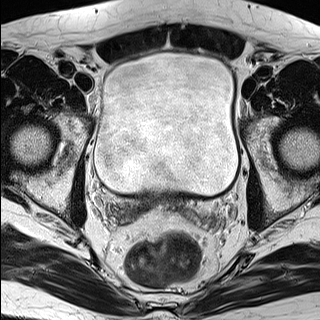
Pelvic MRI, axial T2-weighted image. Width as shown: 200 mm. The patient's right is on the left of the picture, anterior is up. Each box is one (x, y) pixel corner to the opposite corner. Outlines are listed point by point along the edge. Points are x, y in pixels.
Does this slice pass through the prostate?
The prostate is not on this slice. The slice lies above the base of the gland.